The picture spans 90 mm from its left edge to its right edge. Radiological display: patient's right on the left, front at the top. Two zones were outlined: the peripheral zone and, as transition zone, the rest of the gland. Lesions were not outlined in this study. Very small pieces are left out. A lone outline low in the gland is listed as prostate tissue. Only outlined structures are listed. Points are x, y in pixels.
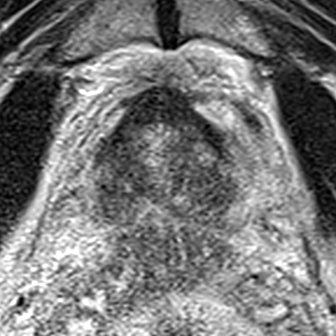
Findings: Prostate MRI, axial T2-weighted image. The peripheral zone lies on both sides: on the right at (90, 201); on the left at (236, 214). Transition zone: (163, 162). On this slice the prostate is 46 mm wide and 34 mm front to back. The peripheral zone is hyperintense to the transition zone.